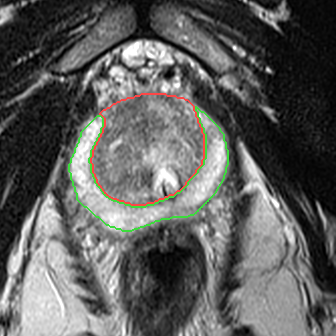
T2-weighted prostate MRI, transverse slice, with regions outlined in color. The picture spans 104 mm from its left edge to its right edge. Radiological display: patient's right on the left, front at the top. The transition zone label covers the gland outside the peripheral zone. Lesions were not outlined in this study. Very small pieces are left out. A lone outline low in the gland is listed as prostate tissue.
The green line outlines the peripheral zone (PZ). Outlined in red: the transition zone.
This slice is at the apex. The peripheral zone is hyperintense to the transition zone.